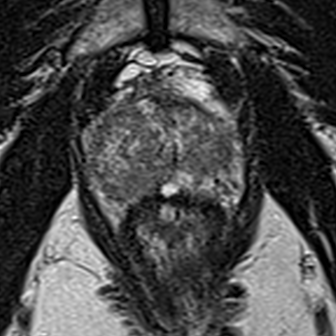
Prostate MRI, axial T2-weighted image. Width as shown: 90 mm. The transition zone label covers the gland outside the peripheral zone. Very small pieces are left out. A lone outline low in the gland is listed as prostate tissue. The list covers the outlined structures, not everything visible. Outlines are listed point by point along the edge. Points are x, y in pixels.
{"level": "apex", "outlined prostate tissue": "outline (135, 90) (193, 97) (229, 121) (243, 154) (231, 199) (160, 190) (118, 213) (102, 208) (83, 145) (92, 122)"}